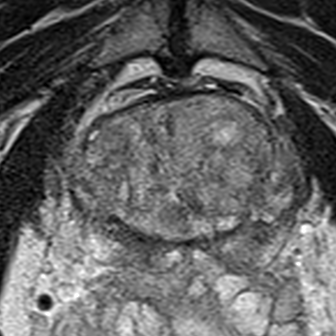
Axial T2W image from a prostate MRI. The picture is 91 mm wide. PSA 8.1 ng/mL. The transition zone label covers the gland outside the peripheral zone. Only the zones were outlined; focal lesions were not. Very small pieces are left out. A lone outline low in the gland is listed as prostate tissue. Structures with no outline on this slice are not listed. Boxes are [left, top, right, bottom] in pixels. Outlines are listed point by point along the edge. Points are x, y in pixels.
Findings: The peripheral zone is at outline 293,180 294,221 282,250 261,269 232,269 218,260 208,246 160,246 132,262 110,267 91,255 79,234 81,218 74,206 75,196 81,207 95,221 130,235 154,237 173,244 193,244 238,235 267,223 286,204. Transition zone (TZ): box [72, 92, 291, 244]. About 85% of the gland's area here is transition zone.